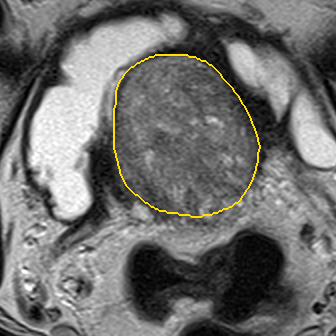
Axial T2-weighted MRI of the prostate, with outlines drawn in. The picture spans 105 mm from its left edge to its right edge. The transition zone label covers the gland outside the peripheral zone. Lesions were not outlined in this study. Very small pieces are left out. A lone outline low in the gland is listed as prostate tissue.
{"yellow": "transition zone (TZ)"}